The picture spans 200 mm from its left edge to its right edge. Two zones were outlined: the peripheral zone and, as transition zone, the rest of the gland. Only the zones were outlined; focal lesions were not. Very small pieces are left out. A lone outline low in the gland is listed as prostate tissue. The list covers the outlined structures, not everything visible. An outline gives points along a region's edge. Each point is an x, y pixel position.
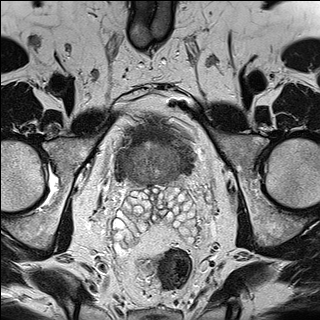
- Axial T2-weighted MRI of the prostate.
- This slice is at the base.
- Transition zone (TZ): outline (143, 143) (159, 143) (175, 150) (180, 157) (178, 175) (160, 184) (136, 181) (127, 168) (127, 158).